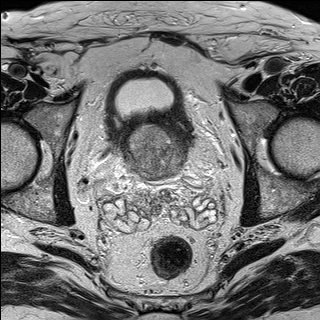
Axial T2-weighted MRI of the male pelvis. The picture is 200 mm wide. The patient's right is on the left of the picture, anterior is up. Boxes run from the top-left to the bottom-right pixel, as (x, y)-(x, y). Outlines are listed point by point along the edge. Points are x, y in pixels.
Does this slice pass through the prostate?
Yes.
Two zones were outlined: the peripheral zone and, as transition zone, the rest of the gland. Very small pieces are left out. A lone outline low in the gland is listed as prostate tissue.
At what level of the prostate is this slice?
Base.
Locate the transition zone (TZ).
Outline (145, 124) (164, 127) (178, 143) (179, 165) (166, 177) (142, 177) (131, 169) (126, 158) (125, 144) (130, 133).